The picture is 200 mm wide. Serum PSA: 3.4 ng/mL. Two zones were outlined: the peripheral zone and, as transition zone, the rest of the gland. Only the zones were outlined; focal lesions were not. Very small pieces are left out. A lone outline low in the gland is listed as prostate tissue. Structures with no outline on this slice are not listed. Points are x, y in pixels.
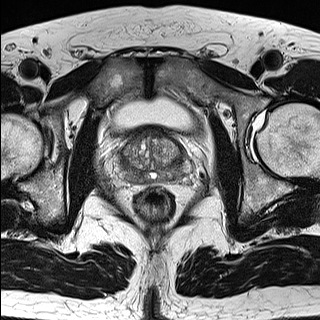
Findings: T2-weighted prostate MRI, transverse slice. Position of the peripheral zone: (179, 169). Position of the transition zone (TZ): (148, 153). On this slice the prostate is 49 mm wide and 29 mm front to back. The transition zone makes up about 45% of the gland's cross-section.